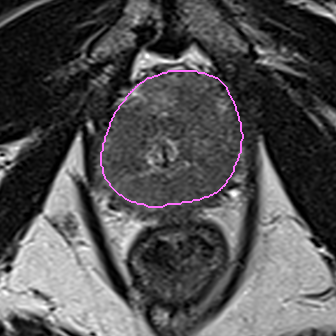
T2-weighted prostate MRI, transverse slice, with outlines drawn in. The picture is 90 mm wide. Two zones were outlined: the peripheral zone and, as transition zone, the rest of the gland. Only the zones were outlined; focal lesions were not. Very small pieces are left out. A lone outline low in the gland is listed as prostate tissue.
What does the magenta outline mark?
Prostate tissue.